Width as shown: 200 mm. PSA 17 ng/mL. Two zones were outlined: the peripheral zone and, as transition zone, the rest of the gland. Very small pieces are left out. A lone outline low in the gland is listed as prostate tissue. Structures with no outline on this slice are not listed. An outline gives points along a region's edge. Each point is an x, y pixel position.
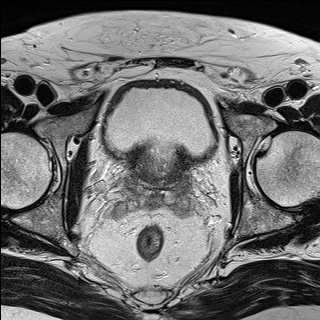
Findings: T2-weighted prostate MRI, transverse slice. Level: base. Position of the transition zone (TZ): outline 150,143 170,143 179,148 182,168 172,179 151,182 136,171 138,157.